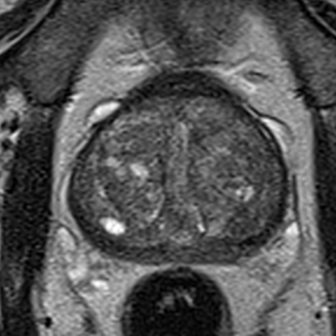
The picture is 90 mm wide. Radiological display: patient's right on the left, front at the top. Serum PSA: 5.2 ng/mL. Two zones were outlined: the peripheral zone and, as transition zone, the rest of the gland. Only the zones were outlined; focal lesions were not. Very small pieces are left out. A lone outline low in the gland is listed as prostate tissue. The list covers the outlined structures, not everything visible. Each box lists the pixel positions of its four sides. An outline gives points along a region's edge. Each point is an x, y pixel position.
Axial T2-weighted MRI of the prostate. Level: mid-gland. The peripheral zone is at outline (264, 234) (265, 238) (250, 250) (218, 259) (178, 257) (165, 262) (147, 262) (108, 249) (160, 250) (191, 243) (242, 243). Position of the transition zone (TZ): box left=73, top=91, right=283, bottom=250. On this slice the prostate is 56 mm wide and 46 mm front to back. The transition zone makes up about 95% of the gland's cross-section.